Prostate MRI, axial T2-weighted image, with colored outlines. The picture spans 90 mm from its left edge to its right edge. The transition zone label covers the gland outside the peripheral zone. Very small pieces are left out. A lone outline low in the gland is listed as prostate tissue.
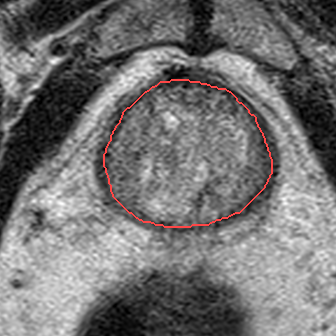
Outlines: Outlined in red: the transition zone (TZ).